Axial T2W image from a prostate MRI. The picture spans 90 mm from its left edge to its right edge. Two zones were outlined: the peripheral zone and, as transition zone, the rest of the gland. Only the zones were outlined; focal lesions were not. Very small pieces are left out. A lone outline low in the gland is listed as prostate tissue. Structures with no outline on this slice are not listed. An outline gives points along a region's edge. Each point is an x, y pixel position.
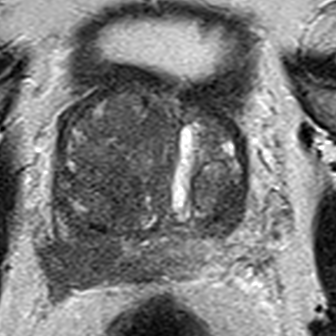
- Level: mid-gland.
- Position of the peripheral zone: outline 58,197 82,222 124,236 205,234 225,225 246,199 251,216 239,247 208,271 157,283 74,283 53,269 45,252.
- Position of the transition zone (TZ): outline 135,81 199,100 240,134 245,191 227,226 179,240 109,235 61,201 56,158 68,118 99,91.
- On this slice the prostate is 55 mm wide and 54 mm front to back.
- About 70% of the gland's area here is transition zone.